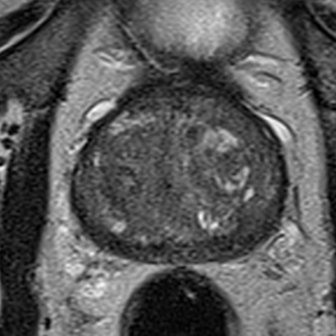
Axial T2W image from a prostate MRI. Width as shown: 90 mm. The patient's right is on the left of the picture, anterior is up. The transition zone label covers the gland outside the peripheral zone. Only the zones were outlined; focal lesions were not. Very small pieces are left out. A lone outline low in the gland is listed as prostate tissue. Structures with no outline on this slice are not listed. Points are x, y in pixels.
- Transition zone: (178, 174).